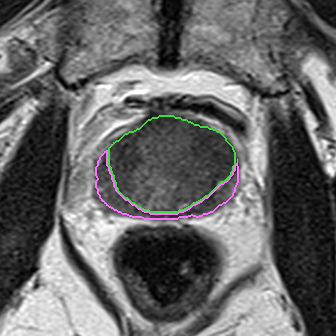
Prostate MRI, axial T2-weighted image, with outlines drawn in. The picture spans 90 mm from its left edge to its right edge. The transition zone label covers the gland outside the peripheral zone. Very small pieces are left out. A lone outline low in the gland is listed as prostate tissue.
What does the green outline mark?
The transition zone (TZ).
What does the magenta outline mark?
The peripheral zone.
The slice passes through the prostate at the mid-gland. On this slice the prostate is 39 mm wide and 28 mm front to back. The transition zone makes up about 80% of the gland's cross-section.